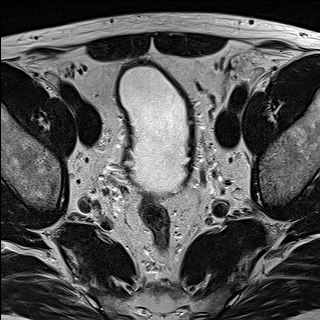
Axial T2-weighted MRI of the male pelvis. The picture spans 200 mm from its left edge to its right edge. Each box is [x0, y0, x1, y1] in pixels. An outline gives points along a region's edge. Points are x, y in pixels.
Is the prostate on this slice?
No. The slice lies above the base of the gland.